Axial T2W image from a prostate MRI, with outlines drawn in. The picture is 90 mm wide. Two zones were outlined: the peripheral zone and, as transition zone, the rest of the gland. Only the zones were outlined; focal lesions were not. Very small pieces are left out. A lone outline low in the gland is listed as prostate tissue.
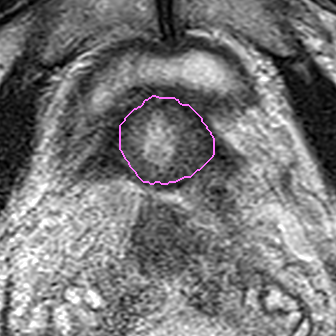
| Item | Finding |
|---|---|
| Magenta | transition zone |
The slice passes through the prostate at the base.